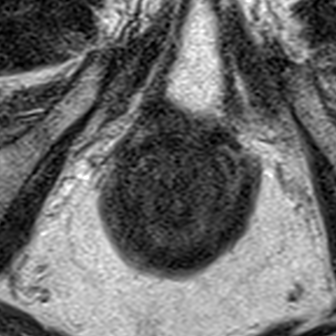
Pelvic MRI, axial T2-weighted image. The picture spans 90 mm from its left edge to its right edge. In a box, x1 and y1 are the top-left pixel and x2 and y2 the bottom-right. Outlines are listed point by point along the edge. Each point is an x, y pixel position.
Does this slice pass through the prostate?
The prostate is not on this slice. The slice lies below the apex of the gland.